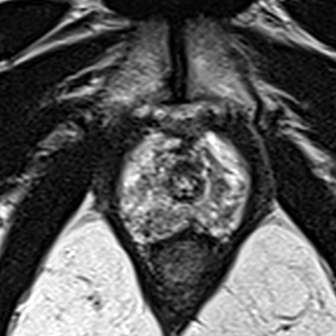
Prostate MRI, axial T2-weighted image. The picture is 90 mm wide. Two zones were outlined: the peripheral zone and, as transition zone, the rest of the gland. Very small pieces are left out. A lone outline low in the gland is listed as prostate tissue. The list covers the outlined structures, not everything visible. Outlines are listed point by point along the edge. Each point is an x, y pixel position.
- This slice is at the apex.
- The peripheral zone (PZ) is at outline 199,132 226,141 245,158 250,194 240,218 221,232 184,230 163,239 131,234 117,208 119,175 131,151 151,135 157,189 170,202 185,204 199,197 208,181 194,154.
- Position of the transition zone: outline 174,126 199,132 195,153 209,172 201,196 186,205 169,203 153,182 156,157 151,135.
- The gland measures 36 mm transverse by 30 mm anteroposterior on this slice.
- The transition zone makes up about 30% of the gland's cross-section.
- The peripheral zone is hyperintense to the transition zone.